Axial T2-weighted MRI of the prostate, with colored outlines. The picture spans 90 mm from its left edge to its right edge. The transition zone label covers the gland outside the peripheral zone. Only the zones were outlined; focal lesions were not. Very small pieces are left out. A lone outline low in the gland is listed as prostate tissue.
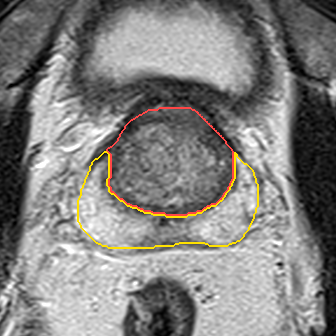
{"yellow": "peripheral zone", "red": "transition zone"}